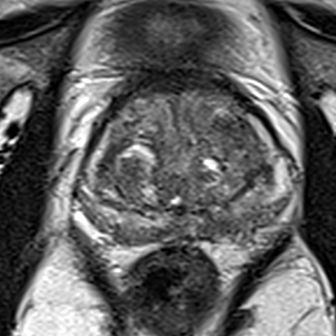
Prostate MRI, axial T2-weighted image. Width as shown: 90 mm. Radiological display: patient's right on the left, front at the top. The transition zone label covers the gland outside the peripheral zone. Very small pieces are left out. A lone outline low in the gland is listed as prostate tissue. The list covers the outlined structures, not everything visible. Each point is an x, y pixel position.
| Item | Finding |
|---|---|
| Level | mid-gland |
| Peripheral zone (PZ) | (247, 208) |
| Transition zone | (192, 143) |
| Gland size | 55 x 41 mm (transverse x anteroposterior) |